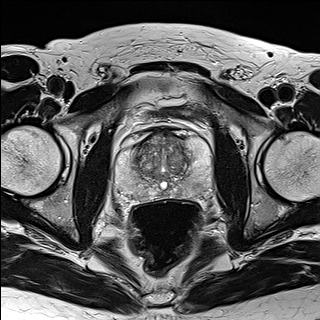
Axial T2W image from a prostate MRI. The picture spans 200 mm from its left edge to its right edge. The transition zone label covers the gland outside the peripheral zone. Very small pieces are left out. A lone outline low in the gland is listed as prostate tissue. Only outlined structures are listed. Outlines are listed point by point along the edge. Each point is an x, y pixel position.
Level: mid-gland. The peripheral zone is at outline 188,136 202,137 211,146 214,156 212,185 205,191 188,197 149,201 138,201 120,191 114,175 117,155 123,149 137,146 135,166 139,176 146,182 160,184 162,189 166,189 167,183 173,182 188,169 189,159 185,146 185,137. The transition zone (TZ) is at outline 160,130 185,137 190,166 174,182 153,184 139,177 135,152 137,145. About 40% of the gland's area here is transition zone. The peripheral zone has higher T2 signal than the transition zone.